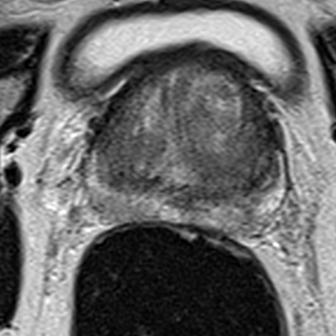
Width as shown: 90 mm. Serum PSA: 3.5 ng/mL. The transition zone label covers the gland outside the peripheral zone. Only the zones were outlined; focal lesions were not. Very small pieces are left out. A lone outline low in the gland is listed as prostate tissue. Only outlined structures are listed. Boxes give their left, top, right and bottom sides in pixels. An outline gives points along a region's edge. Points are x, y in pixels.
Axial T2-weighted MRI of the prostate. This slice is at the mid-gland. The peripheral zone (PZ) is at outline (101, 142) (102, 170) (122, 185) (206, 192) (238, 192) (255, 185) (268, 166) (271, 144) (282, 157) (284, 192) (251, 234) (226, 234) (178, 220) (116, 220) (93, 204) (86, 183) (88, 156). Transition zone (TZ): box left=100, top=64, right=270, bottom=192. About 70% of the gland's area here is transition zone.